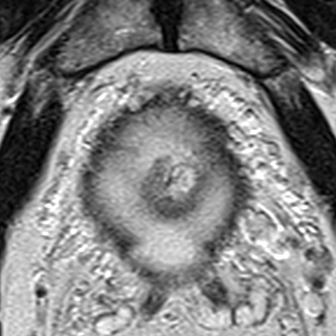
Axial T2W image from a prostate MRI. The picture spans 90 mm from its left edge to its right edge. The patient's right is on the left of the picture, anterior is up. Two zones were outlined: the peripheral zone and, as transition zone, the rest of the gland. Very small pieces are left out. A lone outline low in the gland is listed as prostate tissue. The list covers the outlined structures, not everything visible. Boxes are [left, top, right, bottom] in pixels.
{"level": "base", "transition zone (TZ)": "box [151, 163, 194, 209]"}